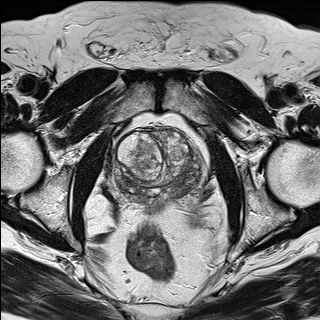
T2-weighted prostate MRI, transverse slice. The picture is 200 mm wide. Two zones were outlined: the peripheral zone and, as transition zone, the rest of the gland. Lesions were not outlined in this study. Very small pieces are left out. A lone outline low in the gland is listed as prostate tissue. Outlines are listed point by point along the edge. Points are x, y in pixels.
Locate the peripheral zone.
Outline 187,139 195,145 200,160 198,178 188,191 169,200 147,203 131,197 120,188 113,171 113,161 116,158 124,175 132,183 141,188 159,188 176,180 188,169 193,158 192,151.
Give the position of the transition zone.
Outline 149,128 177,129 187,138 193,150 188,170 160,189 140,189 131,183 114,158 119,144 127,136.
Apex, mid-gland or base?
Mid-gland.